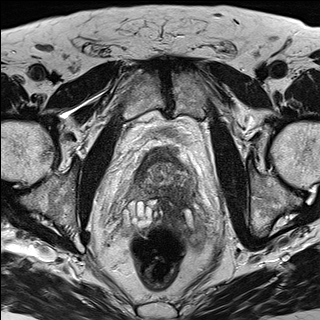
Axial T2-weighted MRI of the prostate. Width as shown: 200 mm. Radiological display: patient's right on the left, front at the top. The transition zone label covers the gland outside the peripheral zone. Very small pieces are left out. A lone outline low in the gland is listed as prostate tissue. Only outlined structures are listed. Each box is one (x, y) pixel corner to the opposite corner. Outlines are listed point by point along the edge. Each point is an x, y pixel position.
Findings: Level: base. Peripheral zone: outline 163,147 178,150 195,169 199,191 188,206 173,205 165,199 143,199 138,193 136,172 145,154 152,148, with a gap at outline 158,160 176,162 183,166 189,174 188,183 182,188 165,186 160,188 151,185 147,180 146,170 148,165. The transition zone is at box (146, 160) to (189, 188). About 35% of the gland's area here is transition zone.